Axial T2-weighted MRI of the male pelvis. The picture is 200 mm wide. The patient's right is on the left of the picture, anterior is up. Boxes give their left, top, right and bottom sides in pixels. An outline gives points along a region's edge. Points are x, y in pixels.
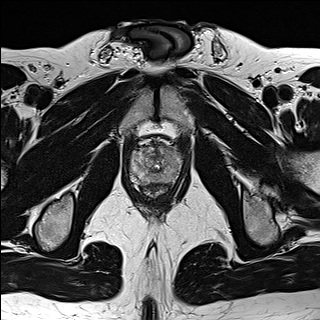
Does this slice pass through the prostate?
Yes.
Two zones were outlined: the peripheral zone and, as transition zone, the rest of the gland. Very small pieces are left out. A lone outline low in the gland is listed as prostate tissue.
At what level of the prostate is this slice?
Apex.
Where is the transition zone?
(156, 160).
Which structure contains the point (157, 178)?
The peripheral zone.